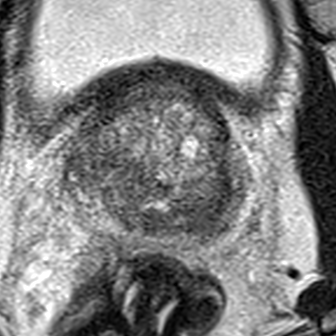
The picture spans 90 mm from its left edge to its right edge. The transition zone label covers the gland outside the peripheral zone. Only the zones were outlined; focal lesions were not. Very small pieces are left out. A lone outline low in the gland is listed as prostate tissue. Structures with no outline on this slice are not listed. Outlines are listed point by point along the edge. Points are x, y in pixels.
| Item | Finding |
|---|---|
| Study | Axial T2-weighted MRI of the prostate |
| Transition zone | outline 139,102 192,104 224,136 231,191 180,234 100,222 66,192 73,146 |